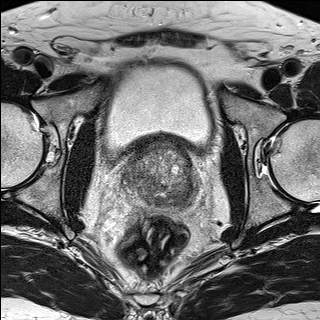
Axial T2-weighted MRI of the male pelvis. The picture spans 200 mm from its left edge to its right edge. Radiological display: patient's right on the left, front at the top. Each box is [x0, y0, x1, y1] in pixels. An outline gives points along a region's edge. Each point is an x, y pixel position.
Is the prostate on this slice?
Yes.
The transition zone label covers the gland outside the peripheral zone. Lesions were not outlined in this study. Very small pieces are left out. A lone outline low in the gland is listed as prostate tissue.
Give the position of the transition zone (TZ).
Outline 153,150 176,151 190,165 193,188 171,207 145,205 122,189 125,169.